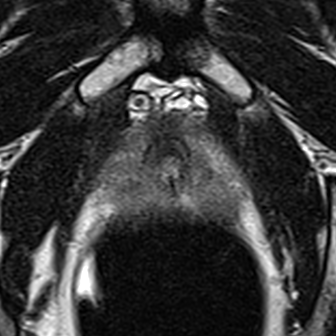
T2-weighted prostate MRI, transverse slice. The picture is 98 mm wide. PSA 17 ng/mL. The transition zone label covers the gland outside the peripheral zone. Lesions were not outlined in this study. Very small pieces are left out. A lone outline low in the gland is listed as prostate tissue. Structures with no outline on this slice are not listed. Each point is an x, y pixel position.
{"level": "apex", "outlined prostate tissue": "(172, 164)"}